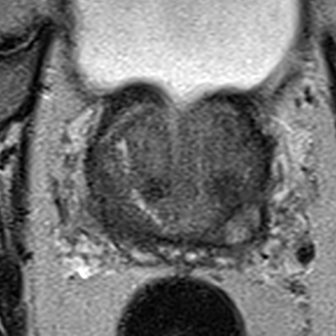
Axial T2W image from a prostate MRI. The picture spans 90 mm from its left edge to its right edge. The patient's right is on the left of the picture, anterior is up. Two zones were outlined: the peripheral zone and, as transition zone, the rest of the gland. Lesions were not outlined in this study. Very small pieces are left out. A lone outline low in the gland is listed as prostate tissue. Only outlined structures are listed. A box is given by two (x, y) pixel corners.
- Position of the transition zone (TZ): box (91, 99)-(269, 245).